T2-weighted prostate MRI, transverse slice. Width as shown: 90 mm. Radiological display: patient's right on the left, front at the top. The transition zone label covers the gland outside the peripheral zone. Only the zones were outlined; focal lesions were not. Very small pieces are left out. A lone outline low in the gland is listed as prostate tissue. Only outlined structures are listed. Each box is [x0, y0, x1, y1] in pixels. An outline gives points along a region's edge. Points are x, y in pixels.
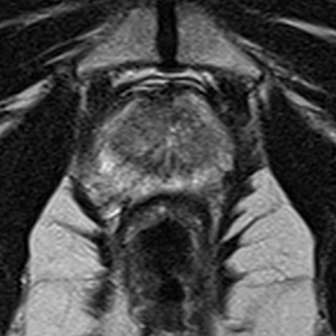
- Peripheral zone: outline 181,89 204,99 234,141 232,163 217,188 145,199 128,199 112,190 94,170 94,137 115,111 136,97 141,98 141,105 127,119 120,133 120,148 130,161 154,171 186,173 203,166 215,154 217,142 213,128 200,115 183,107 178,100.
- Position of the transition zone (TZ): box [120, 90, 217, 173].
- The gland measures 38 mm transverse by 29 mm anteroposterior on this slice.
- The transition zone makes up about 50% of the gland's cross-section.
- The peripheral zone has higher T2 signal than the transition zone.